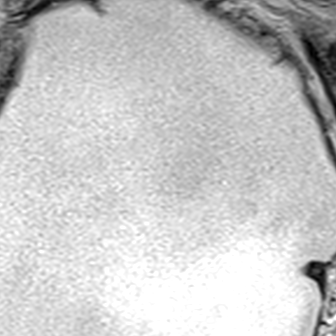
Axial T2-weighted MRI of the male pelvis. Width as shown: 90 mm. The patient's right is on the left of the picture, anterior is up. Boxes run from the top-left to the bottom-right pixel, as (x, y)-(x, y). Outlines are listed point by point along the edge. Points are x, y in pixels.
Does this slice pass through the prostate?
The prostate is not on this slice. The slice is superior to the prostate base.